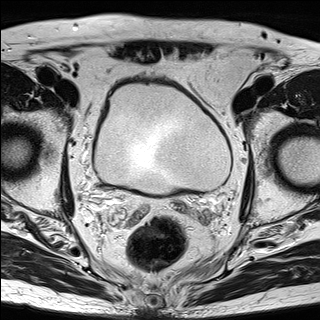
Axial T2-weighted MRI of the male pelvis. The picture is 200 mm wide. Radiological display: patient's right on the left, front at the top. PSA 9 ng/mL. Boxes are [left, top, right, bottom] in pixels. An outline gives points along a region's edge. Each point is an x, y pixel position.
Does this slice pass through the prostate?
The prostate is not on this slice. The slice lies above the base of the gland.